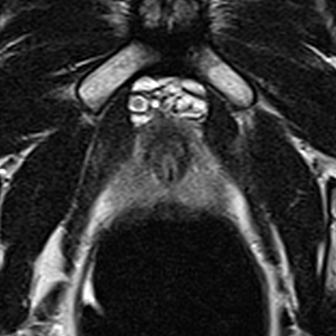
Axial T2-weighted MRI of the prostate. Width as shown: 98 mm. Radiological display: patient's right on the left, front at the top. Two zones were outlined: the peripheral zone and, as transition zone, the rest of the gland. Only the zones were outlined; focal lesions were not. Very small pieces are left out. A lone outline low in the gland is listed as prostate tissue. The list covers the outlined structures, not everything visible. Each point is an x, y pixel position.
- The slice passes through the prostate at the apex.
- Position of the outlined prostate tissue: (169, 173).